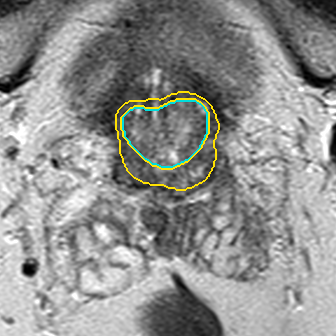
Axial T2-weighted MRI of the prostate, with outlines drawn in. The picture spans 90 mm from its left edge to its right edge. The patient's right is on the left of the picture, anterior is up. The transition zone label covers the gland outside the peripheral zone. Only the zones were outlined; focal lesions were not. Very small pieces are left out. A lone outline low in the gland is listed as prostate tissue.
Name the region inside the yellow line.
The peripheral zone.
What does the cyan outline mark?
The transition zone.
Level: base.